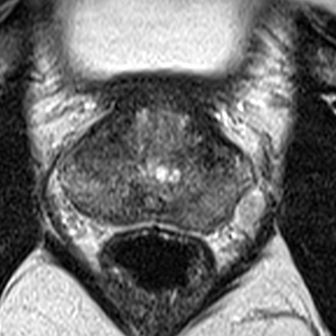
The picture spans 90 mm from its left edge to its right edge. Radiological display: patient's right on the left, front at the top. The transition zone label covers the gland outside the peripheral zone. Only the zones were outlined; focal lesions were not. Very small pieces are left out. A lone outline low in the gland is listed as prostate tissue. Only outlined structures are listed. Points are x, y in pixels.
{"study": "Axial T2-weighted MRI of the prostate", "level": "mid-gland", "peripheral zone (PZ)": "(86, 192)", "transition zone (TZ)": "(153, 155)", "transition zone share": "about 65% of the gland's area"}